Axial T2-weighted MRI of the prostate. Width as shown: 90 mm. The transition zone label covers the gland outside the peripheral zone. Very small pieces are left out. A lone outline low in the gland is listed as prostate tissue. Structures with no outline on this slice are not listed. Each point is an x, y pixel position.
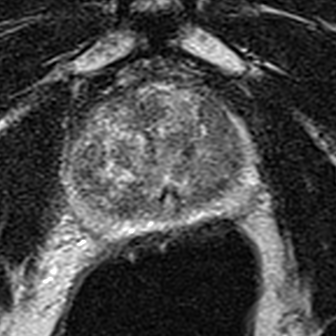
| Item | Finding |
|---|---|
| Peripheral zone (PZ) | (239, 195) |
| Transition zone | (158, 148) |
| Gland size | 54 x 42 mm (transverse x anteroposterior) |
| Transition zone share | about 80% of the gland's area |
| Peripheral zone signal | hyperintense to the transition zone |